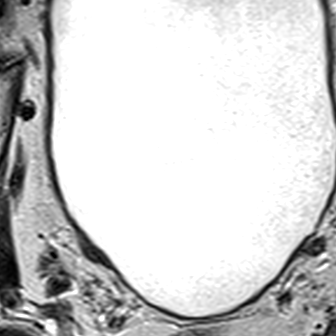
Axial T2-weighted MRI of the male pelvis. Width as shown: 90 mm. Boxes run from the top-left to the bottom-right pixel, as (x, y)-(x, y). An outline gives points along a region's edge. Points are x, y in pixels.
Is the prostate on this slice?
No. The slice is superior to the prostate base.